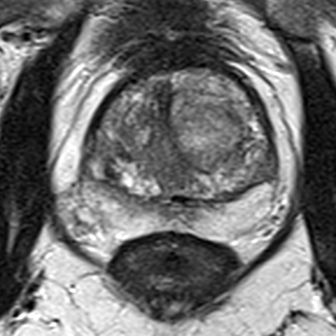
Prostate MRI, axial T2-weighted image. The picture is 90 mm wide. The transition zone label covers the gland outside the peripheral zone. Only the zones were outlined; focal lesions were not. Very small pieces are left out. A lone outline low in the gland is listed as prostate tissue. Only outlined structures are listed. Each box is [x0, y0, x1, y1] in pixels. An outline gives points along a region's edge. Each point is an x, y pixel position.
- This slice is at the mid-gland.
- Peripheral zone: outline 93,146 98,164 118,184 157,201 213,203 230,198 251,186 266,171 269,161 278,175 275,196 263,222 237,238 206,238 183,229 158,229 142,238 124,238 105,228 91,209 84,164.
- Position of the transition zone (TZ): box [93, 63, 271, 203].
- The gland measures 52 mm transverse by 47 mm anteroposterior on this slice.
- The peripheral zone has higher T2 signal than the transition zone.